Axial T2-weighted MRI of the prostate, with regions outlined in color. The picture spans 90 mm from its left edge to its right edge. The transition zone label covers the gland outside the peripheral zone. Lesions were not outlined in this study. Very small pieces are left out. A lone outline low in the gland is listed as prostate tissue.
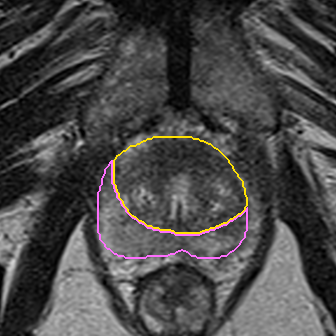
{"magenta": "peripheral zone (PZ)", "yellow": "transition zone (TZ)"}